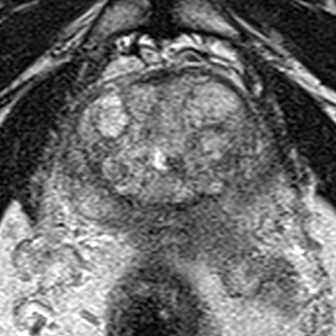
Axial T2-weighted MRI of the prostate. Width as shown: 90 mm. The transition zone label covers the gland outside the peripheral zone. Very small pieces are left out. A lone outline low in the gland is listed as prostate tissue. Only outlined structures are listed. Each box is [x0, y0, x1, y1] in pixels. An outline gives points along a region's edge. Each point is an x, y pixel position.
Findings: The peripheral zone is at outline 257,127 266,146 266,178 251,200 227,214 185,221 95,221 75,209 63,189 63,162 69,142 79,151 99,185 116,197 153,202 166,207 204,202 233,192 243,179. Transition zone (TZ): box [70, 76, 257, 207]. On this slice the prostate is 56 mm wide and 39 mm front to back. About 75% of the gland's area here is transition zone.